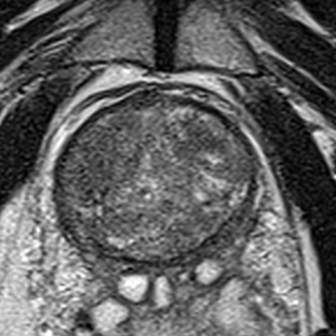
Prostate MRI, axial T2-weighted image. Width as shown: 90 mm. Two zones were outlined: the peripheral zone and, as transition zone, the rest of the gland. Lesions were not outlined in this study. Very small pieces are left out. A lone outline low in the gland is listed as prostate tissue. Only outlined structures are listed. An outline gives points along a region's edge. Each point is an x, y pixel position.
The transition zone is at outline (140, 97) (211, 108) (254, 153) (254, 185) (235, 227) (162, 264) (86, 248) (57, 195) (77, 128).